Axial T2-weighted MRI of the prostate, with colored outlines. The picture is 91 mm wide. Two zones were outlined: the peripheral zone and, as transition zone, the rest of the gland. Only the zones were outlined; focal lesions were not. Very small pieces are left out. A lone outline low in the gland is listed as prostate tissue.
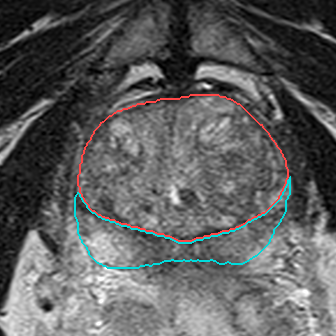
{"cyan": "peripheral zone (PZ)", "red": "transition zone"}